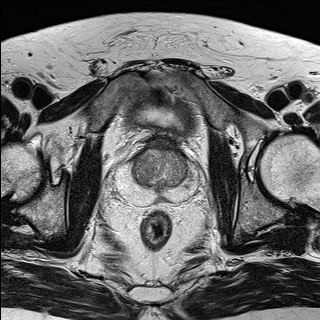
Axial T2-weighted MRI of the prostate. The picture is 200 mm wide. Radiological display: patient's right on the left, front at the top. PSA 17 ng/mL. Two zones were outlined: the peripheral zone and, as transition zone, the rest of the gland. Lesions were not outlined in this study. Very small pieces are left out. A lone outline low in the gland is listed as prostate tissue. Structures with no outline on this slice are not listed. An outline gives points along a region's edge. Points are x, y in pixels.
Findings: Level: mid-gland. The peripheral zone (PZ) is at outline (185, 157) (197, 169) (200, 182) (196, 195) (186, 202) (176, 204) (161, 200) (148, 207) (141, 207) (134, 206) (121, 197) (115, 178) (115, 171) (120, 165) (133, 161) (134, 173) (139, 183) (147, 187) (167, 188) (180, 184) (188, 175) (189, 166). The transition zone is at outline (145, 149) (174, 150) (184, 156) (189, 165) (186, 179) (168, 188) (138, 183) (130, 160). The gland measures 53 mm transverse by 36 mm anteroposterior on this slice. About 50% of the gland's area here is transition zone. The peripheral zone has higher T2 signal than the transition zone.